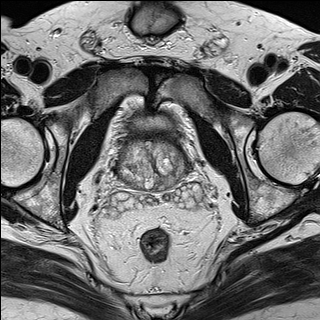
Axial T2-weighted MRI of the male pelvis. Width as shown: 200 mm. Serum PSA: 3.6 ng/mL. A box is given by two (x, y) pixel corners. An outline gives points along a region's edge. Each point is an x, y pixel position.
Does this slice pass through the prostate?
Yes.
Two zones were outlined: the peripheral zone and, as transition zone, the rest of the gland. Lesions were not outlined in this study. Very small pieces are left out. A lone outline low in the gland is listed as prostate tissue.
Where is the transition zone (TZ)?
Outline (145, 134) (165, 138) (182, 152) (185, 171) (176, 184) (165, 189) (146, 189) (131, 185) (121, 177) (118, 170) (121, 151) (131, 139).